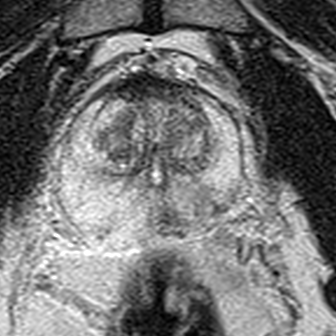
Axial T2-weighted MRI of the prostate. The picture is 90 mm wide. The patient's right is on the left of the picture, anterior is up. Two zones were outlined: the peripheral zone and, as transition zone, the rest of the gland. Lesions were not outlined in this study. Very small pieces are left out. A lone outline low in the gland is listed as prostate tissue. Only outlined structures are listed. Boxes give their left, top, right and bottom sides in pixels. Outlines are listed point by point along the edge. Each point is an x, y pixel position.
Findings: This slice is at the mid-gland. Position of the peripheral zone (PZ): outline (110, 90) (90, 129) (90, 154) (104, 172) (119, 182) (163, 182) (200, 171) (212, 158) (207, 95) (239, 133) (244, 169) (232, 201) (201, 225) (151, 238) (104, 240) (83, 230) (59, 201) (56, 156) (81, 108). Position of the transition zone (TZ): box left=89, top=83, right=213, bottom=183. On this slice the prostate is 50 mm wide and 42 mm front to back. About 45% of the gland's area here is transition zone. The peripheral zone has higher T2 signal than the transition zone.